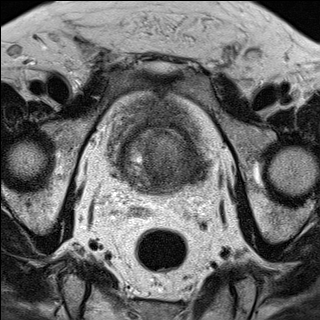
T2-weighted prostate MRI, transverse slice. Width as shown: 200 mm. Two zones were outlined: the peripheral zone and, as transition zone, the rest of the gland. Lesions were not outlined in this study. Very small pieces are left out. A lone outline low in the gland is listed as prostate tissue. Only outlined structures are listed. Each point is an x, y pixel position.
The slice passes through the prostate at the base. Position of the transition zone: (159, 156).